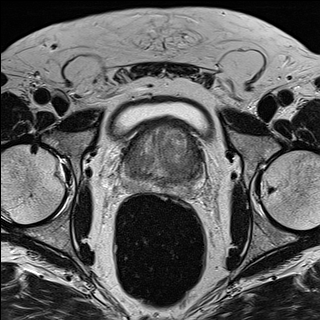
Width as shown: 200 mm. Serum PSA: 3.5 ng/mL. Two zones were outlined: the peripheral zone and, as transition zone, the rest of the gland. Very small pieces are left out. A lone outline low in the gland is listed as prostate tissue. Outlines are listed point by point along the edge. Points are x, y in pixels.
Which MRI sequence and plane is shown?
Axial T2-weighted MRI of the prostate.
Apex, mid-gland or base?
Mid-gland.
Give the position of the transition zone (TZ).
Outline 159,124 180,126 193,137 200,156 193,178 171,181 127,174 126,157 136,139.
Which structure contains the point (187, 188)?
The peripheral zone (PZ).